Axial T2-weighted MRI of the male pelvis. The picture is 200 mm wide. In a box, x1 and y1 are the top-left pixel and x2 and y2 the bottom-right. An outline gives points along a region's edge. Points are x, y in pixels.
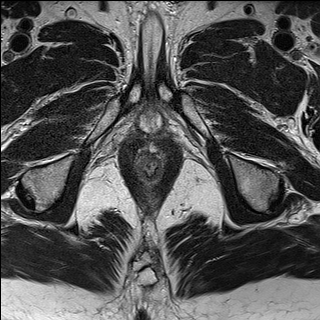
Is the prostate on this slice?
This slice does not pass through the prostate. The slice lies below the apex of the gland.